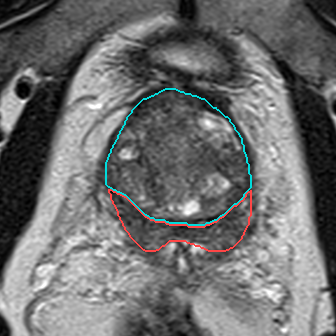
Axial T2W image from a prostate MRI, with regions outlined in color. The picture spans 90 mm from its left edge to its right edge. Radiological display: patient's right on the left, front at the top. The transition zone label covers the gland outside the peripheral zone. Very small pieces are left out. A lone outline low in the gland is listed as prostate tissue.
The red line outlines the peripheral zone. The cyan line outlines the transition zone.
The slice passes through the prostate at the mid-gland. On this slice the prostate is 39 mm wide and 44 mm front to back.